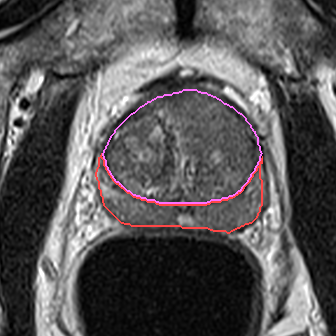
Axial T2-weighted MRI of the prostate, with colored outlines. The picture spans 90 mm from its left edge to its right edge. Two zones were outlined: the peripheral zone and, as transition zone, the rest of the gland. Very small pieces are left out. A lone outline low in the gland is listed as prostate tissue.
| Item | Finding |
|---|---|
| Red | peripheral zone (PZ) |
| Magenta | transition zone (TZ) |
The slice passes through the prostate at the mid-gland. The gland measures 45 mm transverse by 39 mm anteroposterior on this slice. The transition zone makes up about 70% of the gland's cross-section.